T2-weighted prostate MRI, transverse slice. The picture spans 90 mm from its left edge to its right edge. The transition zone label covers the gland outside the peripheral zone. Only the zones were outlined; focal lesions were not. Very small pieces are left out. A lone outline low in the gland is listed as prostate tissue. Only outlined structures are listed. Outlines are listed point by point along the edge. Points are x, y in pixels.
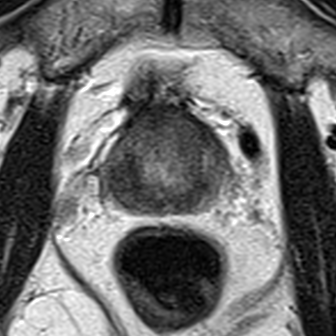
This slice is at the base. Transition zone: outline (153, 108) (184, 110) (218, 138) (227, 178) (205, 208) (136, 215) (106, 190) (111, 151).